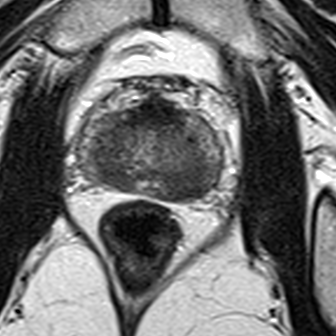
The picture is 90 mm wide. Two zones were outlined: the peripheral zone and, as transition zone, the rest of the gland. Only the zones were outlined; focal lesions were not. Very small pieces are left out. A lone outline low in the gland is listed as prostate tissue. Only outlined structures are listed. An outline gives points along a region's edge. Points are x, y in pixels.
Findings: Axial T2W image from a prostate MRI. Level: base. Peripheral zone: outline (131, 109) (115, 134) (115, 146) (123, 164) (138, 176) (168, 178) (190, 158) (187, 128) (174, 111) (191, 113) (211, 128) (220, 151) (220, 171) (203, 195) (168, 202) (156, 195) (107, 188) (92, 173) (90, 153) (99, 130) (116, 113). Position of the transition zone (TZ): outline (147, 105) (171, 108) (189, 130) (191, 159) (169, 179) (133, 175) (114, 147) (121, 121). On this slice the prostate is 35 mm wide and 26 mm front to back. The transition zone makes up about 45% of the gland's cross-section.